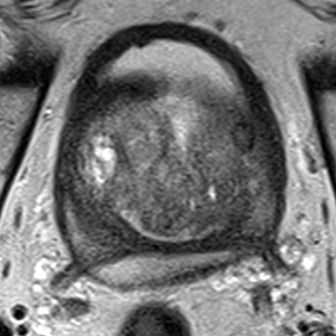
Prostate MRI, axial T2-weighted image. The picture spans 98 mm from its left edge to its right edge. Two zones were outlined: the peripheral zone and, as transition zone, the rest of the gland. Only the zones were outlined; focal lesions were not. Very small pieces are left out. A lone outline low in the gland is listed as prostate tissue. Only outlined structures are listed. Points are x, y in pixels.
This slice is at the base. The transition zone is at (174, 166).